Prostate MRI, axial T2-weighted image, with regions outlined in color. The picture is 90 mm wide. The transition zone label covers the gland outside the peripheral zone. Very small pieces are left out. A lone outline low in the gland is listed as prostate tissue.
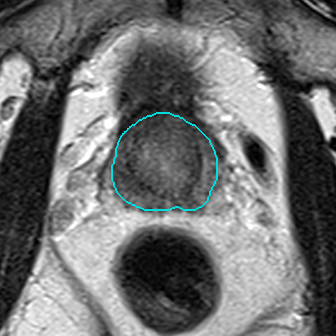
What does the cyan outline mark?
The transition zone (TZ).
Level: base.